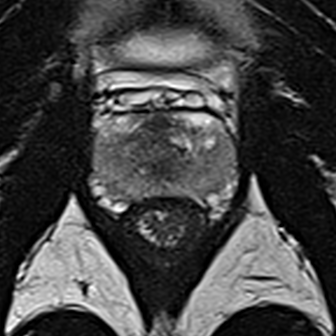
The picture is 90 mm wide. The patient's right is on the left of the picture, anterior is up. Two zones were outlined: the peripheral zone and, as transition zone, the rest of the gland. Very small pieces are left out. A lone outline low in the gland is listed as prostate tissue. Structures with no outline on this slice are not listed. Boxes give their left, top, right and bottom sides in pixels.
T2-weighted prostate MRI, transverse slice. Position of the peripheral zone: box left=96, top=113, right=236, bottom=202. Position of the transition zone: box left=126, top=113, right=189, bottom=179. On this slice the prostate is 38 mm wide and 24 mm front to back. The peripheral zone is hyperintense to the transition zone.